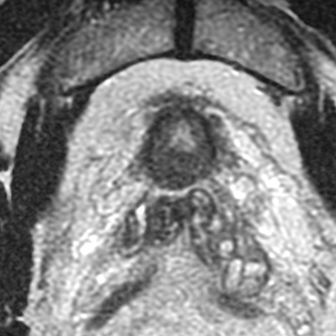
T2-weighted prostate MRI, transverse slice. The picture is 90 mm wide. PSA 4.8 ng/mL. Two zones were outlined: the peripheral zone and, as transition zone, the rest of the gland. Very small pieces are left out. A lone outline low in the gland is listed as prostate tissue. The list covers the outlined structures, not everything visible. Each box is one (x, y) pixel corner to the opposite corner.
Findings: The slice passes through the prostate at the base. The transition zone (TZ) is at box (154, 114) to (211, 178).